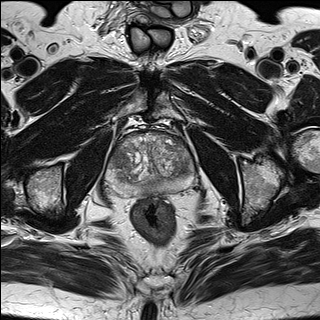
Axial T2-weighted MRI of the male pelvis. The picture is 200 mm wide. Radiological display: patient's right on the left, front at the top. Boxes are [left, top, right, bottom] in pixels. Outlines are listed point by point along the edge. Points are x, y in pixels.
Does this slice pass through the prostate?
Yes.
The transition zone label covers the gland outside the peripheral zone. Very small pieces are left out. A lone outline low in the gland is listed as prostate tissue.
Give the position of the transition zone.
(152, 156).
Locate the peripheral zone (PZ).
(117, 184).